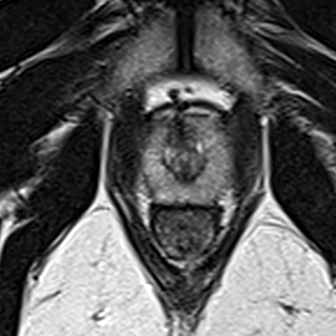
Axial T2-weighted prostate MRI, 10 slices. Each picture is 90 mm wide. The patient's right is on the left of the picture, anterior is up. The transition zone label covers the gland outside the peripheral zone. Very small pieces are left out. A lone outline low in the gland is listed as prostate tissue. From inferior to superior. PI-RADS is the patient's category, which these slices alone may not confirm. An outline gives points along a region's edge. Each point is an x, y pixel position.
Picture 1, apex. The peripheral zone (PZ) is at outline 214,124 233,143 235,165 228,184 219,193 207,198 180,198 152,187 142,169 142,145 145,138 155,131 161,162 178,179 188,184 197,184 212,164 214,151 207,138 207,128.
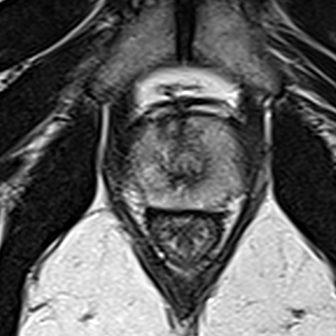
Picture 2, apex. The peripheral zone (PZ) is at outline 209,121 230,126 240,138 247,159 240,186 226,198 200,205 176,203 149,193 130,168 128,148 133,136 143,126 153,126 163,164 176,177 194,184 204,177 214,155 205,134.
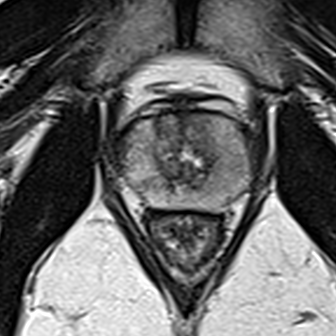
Picture 3, mid-gland. Peripheral zone (PZ): outline 142,120 154,130 156,152 165,171 185,184 199,184 217,158 219,151 210,124 233,124 249,147 249,179 244,189 231,200 203,208 145,196 135,188 121,162 121,141 126,131.
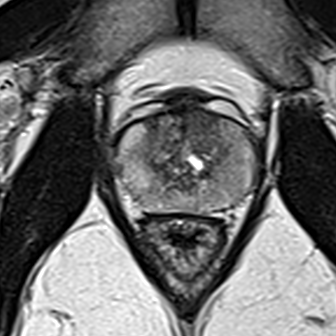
Picture 4, mid-gland. Position of the peripheral zone (PZ): outline 137,122 146,124 149,131 152,167 176,187 195,187 207,181 224,153 224,126 241,128 256,154 251,187 240,198 212,208 161,205 138,196 124,180 116,159 123,132.
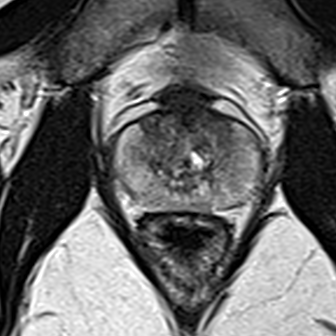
Picture 5, mid-gland. Peripheral zone (PZ): outline 133,124 142,127 149,168 172,189 187,191 217,182 233,162 234,126 246,131 259,149 259,180 244,198 214,208 144,201 123,183 114,160 121,134.
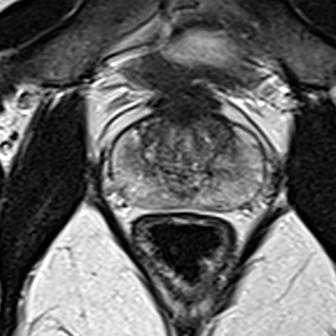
Picture 6, mid-gland. Peripheral zone (PZ): outline 131,126 139,126 142,131 145,169 174,191 203,189 225,179 238,163 235,147 237,128 247,131 261,148 261,181 256,191 245,200 219,208 179,208 174,205 143,203 133,198 119,184 114,174 116,142.
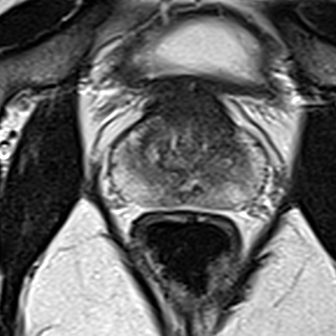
Picture 7, mid-gland. Position of the peripheral zone (PZ): outline 132,128 138,128 142,136 137,165 150,184 178,194 192,194 229,182 242,169 238,131 244,131 263,154 261,186 249,198 221,208 141,203 116,183 112,170 116,144.
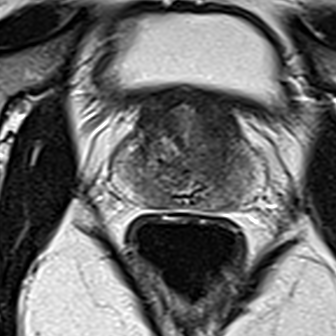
Picture 8, base. The peripheral zone (PZ) lies on both sides: on the right at outline 133,134 137,136 137,151 133,158 135,175 146,189 162,196 164,203 150,203 127,194 114,176 114,159 119,147; on the left at outline 243,138 256,147 263,164 263,175 254,193 226,205 185,205 185,201 223,193 240,180 247,169 240,143.
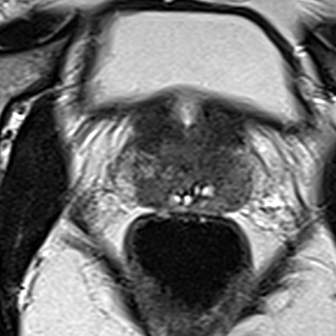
Picture 9, base. Position of the transition zone (TZ): outline 174,119 241,142 256,166 246,201 226,209 152,206 122,191 115,171 125,149.
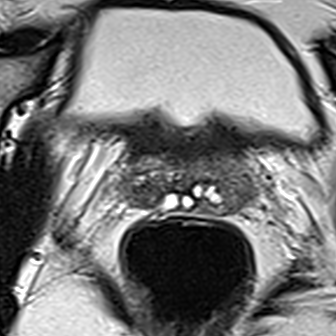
Picture 10, base. Position of the transition zone (TZ): outline 172,135 208,135 235,145 252,172 251,191 232,204 211,185 196,184 148,203 135,200 126,189 130,167 149,145.
- At its widest the gland measures about 41 mm transverse by 27 mm anteroposterior.
- The transition zone accounts for about 60% of the outlined gland volume.
- PI-RADS 3: equivocal for clinically significant cancer.